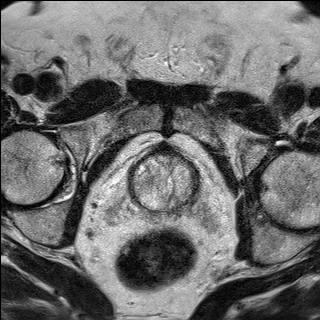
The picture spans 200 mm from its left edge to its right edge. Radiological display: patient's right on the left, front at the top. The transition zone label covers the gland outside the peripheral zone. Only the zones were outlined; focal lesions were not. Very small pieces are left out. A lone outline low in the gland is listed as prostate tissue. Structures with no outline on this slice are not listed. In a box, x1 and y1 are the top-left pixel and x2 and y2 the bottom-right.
- Axial T2W image from a prostate MRI.
- Transition zone: box x1=129 y1=152 x2=197 y2=213.